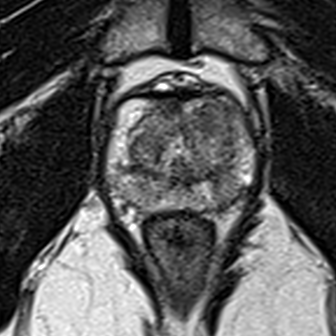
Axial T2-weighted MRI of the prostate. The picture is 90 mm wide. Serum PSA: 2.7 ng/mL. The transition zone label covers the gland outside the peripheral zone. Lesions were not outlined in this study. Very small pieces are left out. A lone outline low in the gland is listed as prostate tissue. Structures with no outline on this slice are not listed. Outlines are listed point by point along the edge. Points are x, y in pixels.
Findings: The peripheral zone is at outline 144,96 217,99 244,116 258,138 247,185 191,213 143,208 117,190 106,169 109,130 124,107, except outline 171,109 216,109 224,116 231,131 231,148 221,165 196,177 176,179 157,174 138,160 135,137 140,126 152,114. Position of the transition zone (TZ): outline 171,107 226,114 233,148 222,167 176,181 136,161 138,125. The gland measures 40 mm transverse by 31 mm anteroposterior on this slice. About 40% of the gland's area here is transition zone.